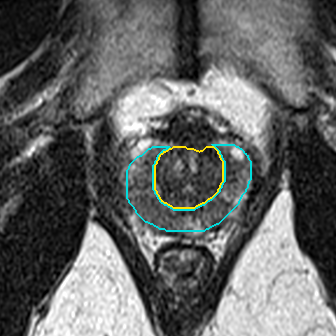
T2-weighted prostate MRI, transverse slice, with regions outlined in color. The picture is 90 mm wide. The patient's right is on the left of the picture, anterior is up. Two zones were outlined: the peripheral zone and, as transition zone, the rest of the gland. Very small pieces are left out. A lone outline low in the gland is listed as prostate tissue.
{"cyan": "peripheral zone", "yellow": "transition zone"}